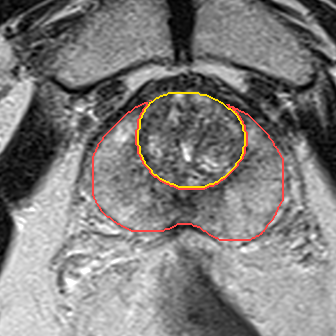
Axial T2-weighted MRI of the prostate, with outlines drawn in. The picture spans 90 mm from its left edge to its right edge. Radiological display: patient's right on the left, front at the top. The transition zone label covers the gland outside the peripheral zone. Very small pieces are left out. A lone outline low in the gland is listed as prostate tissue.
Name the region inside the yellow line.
The transition zone.
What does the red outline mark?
The peripheral zone.
On this slice the prostate is 51 mm wide and 40 mm front to back. About 35% of the gland's area here is transition zone.